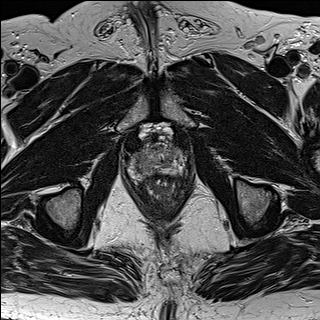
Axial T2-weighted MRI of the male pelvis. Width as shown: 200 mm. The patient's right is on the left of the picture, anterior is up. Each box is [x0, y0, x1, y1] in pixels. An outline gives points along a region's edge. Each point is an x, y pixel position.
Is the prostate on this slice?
Yes.
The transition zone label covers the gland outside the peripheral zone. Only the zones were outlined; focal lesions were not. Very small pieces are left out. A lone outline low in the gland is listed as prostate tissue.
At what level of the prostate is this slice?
Apex.
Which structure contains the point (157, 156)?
The prostate.